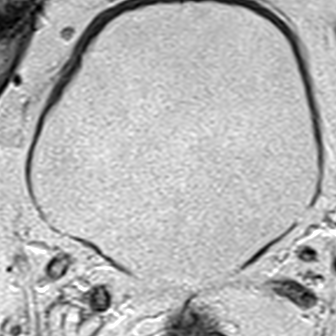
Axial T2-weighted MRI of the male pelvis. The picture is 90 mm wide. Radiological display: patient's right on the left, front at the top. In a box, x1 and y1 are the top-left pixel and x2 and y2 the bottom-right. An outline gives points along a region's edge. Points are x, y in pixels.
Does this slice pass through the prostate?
No. The slice is superior to the prostate base.